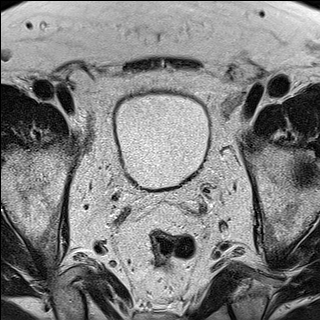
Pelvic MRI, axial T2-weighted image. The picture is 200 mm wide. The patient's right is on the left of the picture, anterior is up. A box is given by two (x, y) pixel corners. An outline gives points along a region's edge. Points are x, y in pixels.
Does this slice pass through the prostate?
This slice does not pass through the prostate. The slice is superior to the prostate base.